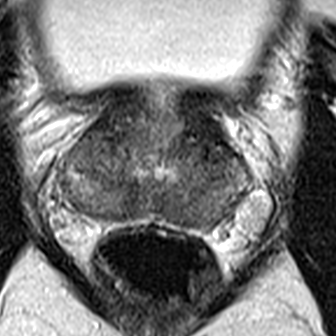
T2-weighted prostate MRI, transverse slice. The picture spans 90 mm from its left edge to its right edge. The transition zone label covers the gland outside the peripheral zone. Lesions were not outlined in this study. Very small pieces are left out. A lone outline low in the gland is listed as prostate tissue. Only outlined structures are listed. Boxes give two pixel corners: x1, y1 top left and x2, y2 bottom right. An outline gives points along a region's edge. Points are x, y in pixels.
{"peripheral zone": "outline 232,156 246,169 246,193 215,227 207,230 188,228 162,216 99,218 83,211 71,199 66,187 66,170 72,161 89,174 98,176 126,204 167,207 195,197", "transition zone": "box x1=71 y1=116 x2=231 y2=207", "gland size": "49 x 31 mm (transverse x anteroposterior)", "transition zone share": "about 65% of the gland's area"}